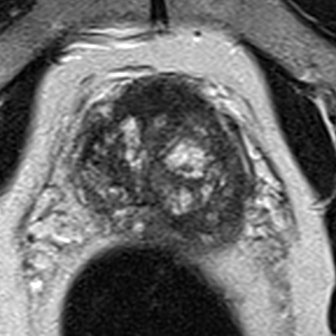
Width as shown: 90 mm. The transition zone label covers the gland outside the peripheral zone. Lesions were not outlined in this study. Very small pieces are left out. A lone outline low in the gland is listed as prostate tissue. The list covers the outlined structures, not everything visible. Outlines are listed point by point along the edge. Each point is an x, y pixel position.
{"study": "Axial T2-weighted MRI of the prostate", "level": "base", "transition zone (TZ)": "outline (122, 115) (184, 115) (224, 139) (238, 178) (238, 214) (224, 238) (197, 245) (129, 236) (79, 202) (72, 168) (91, 132)"}